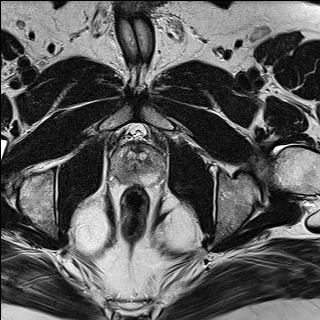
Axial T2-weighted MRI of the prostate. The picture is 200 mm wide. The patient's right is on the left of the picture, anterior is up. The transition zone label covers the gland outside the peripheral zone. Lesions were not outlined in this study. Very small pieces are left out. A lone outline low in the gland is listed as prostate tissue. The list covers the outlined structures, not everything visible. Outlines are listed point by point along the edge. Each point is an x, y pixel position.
This slice is at the mid-gland. Peripheral zone (PZ): outline 133,142 151,145 163,156 166,173 157,186 143,188 136,183 127,184 111,171 112,155, leaving out outline 133,148 145,151 150,158 151,166 143,174 128,172 123,164 125,154. The transition zone is at outline 133,148 145,151 150,158 151,166 143,174 128,172 123,164 125,154. The gland measures 34 mm transverse by 28 mm anteroposterior on this slice.